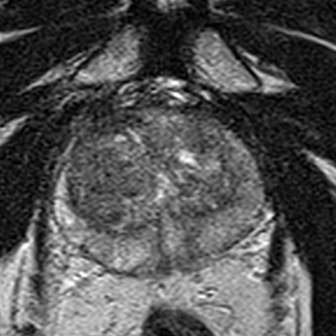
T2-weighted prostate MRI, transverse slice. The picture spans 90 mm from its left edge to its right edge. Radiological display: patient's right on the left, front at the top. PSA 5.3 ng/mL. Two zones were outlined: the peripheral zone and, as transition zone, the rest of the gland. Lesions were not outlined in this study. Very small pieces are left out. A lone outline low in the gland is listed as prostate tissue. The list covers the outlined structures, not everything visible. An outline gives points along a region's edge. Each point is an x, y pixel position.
Position of the peripheral zone (PZ): outline 242,152 253,158 263,178 263,208 256,222 223,251 178,270 123,272 111,268 81,249 58,218 55,185 66,164 72,168 74,196 89,218 106,228 133,230 194,216 222,204 239,182. Position of the transition zone (TZ): outline 147,108 195,113 231,132 243,173 223,205 150,229 105,229 78,207 69,165 53,195 54,173 87,131. The gland measures 56 mm transverse by 44 mm anteroposterior on this slice. About 60% of the gland's area here is transition zone.